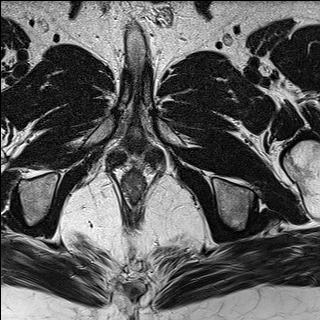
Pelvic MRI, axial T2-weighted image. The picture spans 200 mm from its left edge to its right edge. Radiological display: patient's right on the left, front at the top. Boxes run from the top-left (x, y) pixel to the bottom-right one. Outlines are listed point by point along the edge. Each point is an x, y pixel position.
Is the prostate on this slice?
No. The slice is inferior to the prostate apex.